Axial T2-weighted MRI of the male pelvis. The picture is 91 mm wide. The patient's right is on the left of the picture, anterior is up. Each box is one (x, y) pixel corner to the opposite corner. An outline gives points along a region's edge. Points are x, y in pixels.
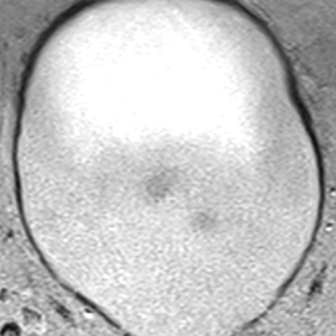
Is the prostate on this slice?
No. The slice lies above the base of the gland.